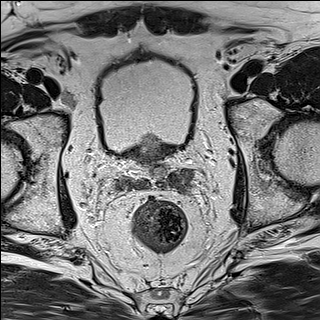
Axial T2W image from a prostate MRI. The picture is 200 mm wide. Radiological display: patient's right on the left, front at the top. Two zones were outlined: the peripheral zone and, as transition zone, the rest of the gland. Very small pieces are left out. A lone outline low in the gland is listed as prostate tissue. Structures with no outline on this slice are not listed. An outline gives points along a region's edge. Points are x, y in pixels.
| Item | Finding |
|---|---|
| Level | base |
| Transition zone | outline 148,136 156,137 160,144 159,152 151,157 142,155 140,149 142,141 |